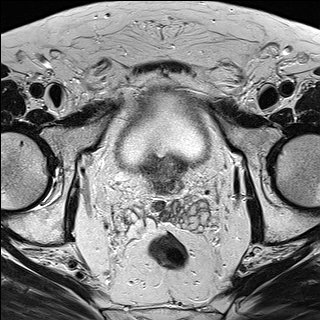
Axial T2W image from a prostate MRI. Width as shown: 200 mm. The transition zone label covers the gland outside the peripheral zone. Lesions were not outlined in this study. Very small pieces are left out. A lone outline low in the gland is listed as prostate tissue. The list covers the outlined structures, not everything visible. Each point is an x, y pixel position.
Level: base. The transition zone (TZ) is at (166, 169).